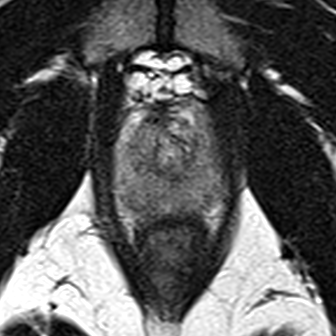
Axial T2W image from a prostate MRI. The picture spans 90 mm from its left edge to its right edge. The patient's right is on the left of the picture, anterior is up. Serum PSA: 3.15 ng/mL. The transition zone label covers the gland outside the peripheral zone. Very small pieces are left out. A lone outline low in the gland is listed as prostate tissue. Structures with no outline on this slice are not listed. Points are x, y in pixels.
{"level": "apex", "peripheral zone (PZ)": "(199, 189)", "transition zone": "(160, 155)"}